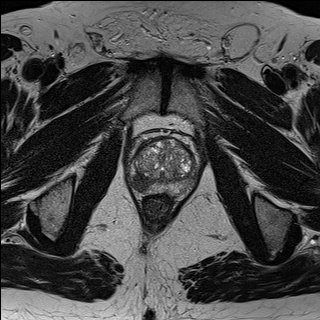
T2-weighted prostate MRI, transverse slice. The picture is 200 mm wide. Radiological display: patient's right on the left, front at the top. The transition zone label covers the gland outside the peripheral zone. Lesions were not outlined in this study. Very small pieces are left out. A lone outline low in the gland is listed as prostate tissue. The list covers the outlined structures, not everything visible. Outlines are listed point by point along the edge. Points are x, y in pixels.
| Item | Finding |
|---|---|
| Peripheral zone (PZ) | outline (192, 160) (194, 171) (192, 178) (189, 184) (178, 193) (160, 192) (153, 195) (145, 194) (134, 186) (130, 178) (130, 168) (134, 162) (139, 172) (146, 178) (157, 181) (180, 178) (189, 172) (192, 166) |
| Transition zone (TZ) | outline (164, 139) (175, 140) (189, 151) (192, 170) (184, 177) (166, 181) (145, 178) (132, 160) (143, 147) |
| Gland size | 40 x 35 mm (transverse x anteroposterior) |
| Transition zone share | about 65% of the gland's area |